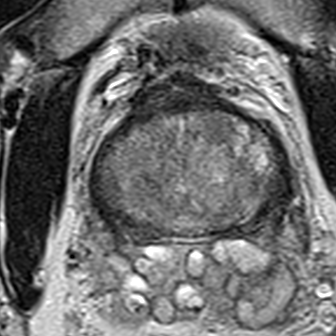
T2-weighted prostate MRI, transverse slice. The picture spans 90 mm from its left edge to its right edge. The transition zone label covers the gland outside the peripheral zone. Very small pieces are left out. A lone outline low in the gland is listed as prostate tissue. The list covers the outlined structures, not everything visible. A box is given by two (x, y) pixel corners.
Findings: Level: base. The transition zone is at box (100, 112)-(273, 228).